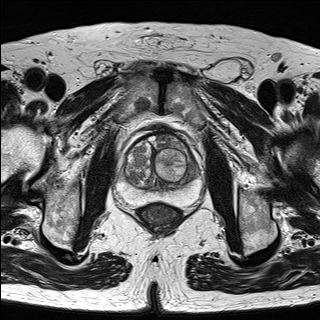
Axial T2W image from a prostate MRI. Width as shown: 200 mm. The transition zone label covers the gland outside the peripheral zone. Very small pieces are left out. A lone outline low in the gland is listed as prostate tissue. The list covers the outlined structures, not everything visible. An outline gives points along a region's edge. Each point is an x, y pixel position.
{"peripheral zone (PZ)": "outline (124, 166) (124, 172) (127, 178) (132, 183) (144, 188) (155, 190) (176, 188) (196, 178) (200, 174) (200, 169) (204, 187) (196, 202) (185, 208) (178, 208) (171, 204) (161, 202) (149, 203) (142, 208) (133, 208) (122, 201) (117, 191) (118, 176)", "transition zone (TZ)": "outline (162, 131) (176, 134) (190, 146) (201, 175) (173, 190) (147, 190) (131, 183) (123, 173) (128, 150) (142, 138)", "peripheral zone signal": "hyperintense to the transition zone"}